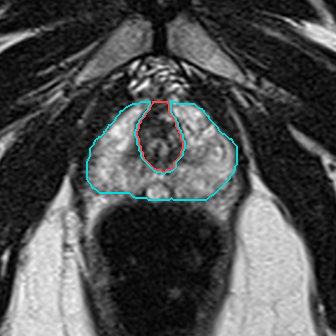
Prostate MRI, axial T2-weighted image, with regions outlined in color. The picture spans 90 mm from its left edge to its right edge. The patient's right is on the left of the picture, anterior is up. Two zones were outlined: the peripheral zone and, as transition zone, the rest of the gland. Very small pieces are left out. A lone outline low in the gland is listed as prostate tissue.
Cyan: the peripheral zone (PZ). Red: the transition zone.
The slice passes through the prostate at the apex. On this slice the prostate is 41 mm wide and 27 mm front to back. The peripheral zone has higher T2 signal than the transition zone.